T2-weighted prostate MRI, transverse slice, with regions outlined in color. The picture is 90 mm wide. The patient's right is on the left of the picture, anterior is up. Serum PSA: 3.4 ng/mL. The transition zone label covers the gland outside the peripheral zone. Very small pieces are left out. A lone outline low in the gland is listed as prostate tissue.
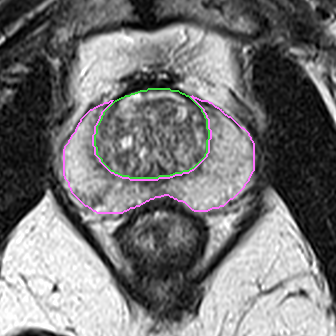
Outlines: The magenta line outlines the peripheral zone. Outlined in green: the transition zone (TZ).
The slice passes through the prostate at the mid-gland. The peripheral zone is hyperintense to the transition zone.